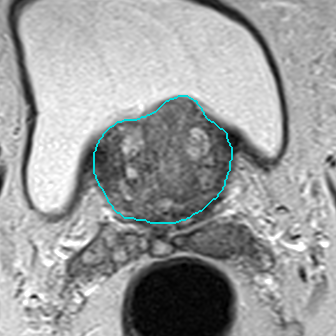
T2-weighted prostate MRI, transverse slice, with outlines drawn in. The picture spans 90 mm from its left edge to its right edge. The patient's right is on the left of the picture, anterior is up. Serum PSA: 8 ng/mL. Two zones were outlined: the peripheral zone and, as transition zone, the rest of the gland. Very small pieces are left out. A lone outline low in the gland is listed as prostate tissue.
The cyan line outlines the transition zone (TZ).
This slice is at the base.